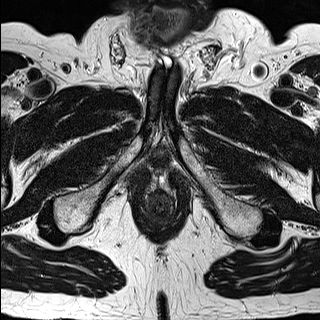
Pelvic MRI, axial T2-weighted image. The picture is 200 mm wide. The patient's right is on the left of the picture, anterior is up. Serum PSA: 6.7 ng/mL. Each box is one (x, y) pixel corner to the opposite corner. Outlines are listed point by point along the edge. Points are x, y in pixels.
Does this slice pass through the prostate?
The prostate is not on this slice. The slice lies below the apex of the gland.